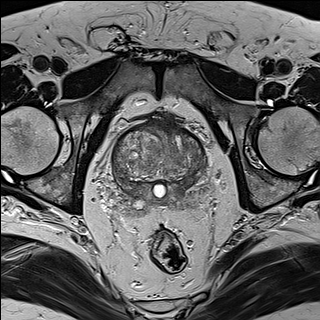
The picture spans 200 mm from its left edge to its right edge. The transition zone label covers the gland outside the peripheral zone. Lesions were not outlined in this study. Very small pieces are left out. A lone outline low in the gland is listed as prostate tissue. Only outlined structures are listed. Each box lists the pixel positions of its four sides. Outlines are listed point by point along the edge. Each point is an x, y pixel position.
Axial T2-weighted MRI of the prostate. Peripheral zone: right part outline (114, 166) (131, 180) (137, 182) (159, 182) (155, 184) (152, 188) (151, 198) (147, 200) (138, 199) (132, 197) (125, 191) (116, 179); left part outline (205, 159) (206, 167) (198, 180) (181, 194) (175, 197) (168, 197) (167, 188) (164, 184) (161, 182) (175, 182) (188, 178) (202, 166). Transition zone: box left=114, top=124, right=205, bottom=183. On this slice the prostate is 58 mm wide and 48 mm front to back.